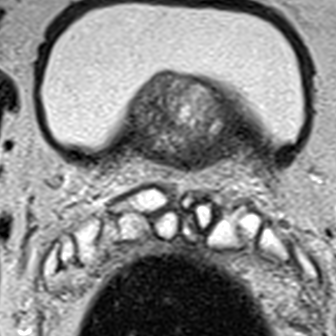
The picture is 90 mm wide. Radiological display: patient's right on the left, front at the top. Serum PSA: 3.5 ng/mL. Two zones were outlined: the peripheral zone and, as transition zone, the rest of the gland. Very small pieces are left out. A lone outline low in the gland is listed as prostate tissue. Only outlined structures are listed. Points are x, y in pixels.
Findings: Prostate MRI, axial T2-weighted image. The slice passes through the prostate at the base. Transition zone: (181, 120).